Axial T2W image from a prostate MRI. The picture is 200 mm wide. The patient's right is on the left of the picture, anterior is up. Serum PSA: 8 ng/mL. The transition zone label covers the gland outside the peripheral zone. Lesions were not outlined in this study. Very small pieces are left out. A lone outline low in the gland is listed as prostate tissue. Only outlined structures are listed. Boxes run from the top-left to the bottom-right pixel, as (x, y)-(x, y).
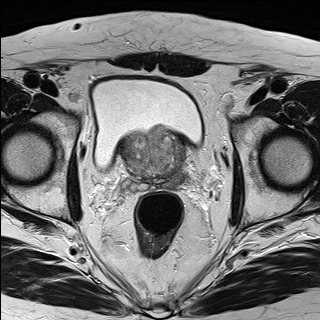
- Position of the transition zone: box (120, 124)-(185, 179).